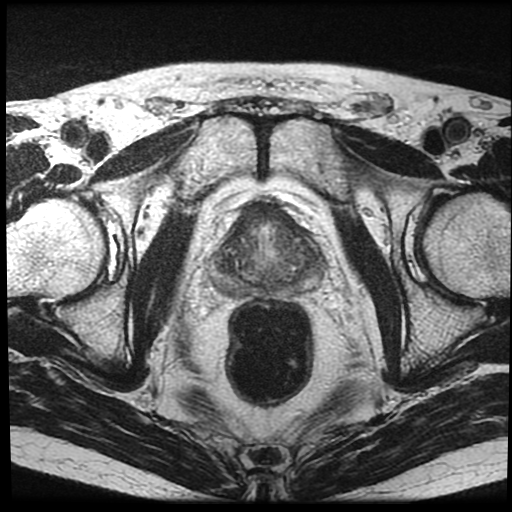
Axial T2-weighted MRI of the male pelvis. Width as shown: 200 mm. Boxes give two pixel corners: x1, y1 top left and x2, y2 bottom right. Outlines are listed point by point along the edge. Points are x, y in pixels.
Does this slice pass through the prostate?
Yes.
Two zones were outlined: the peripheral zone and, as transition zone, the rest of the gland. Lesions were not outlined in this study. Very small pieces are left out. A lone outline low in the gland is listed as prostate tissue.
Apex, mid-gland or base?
Mid-gland.
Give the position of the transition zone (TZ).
Outline 258,203 279,208 309,238 316,257 303,276 253,285 217,268 214,255 242,213.
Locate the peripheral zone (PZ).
Outline 214,257 217,267 223,274 231,278 243,279 254,285 262,284 268,280 298,278 307,272 316,257 319,264 320,279 318,284 308,291 250,293 246,296 234,297 221,292 212,281 210,264.